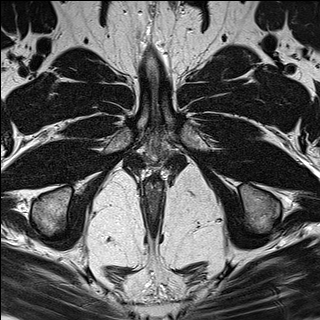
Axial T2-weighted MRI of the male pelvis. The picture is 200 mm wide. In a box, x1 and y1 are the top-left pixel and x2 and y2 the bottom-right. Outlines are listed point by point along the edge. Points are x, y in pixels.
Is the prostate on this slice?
No. The slice lies below the apex of the gland.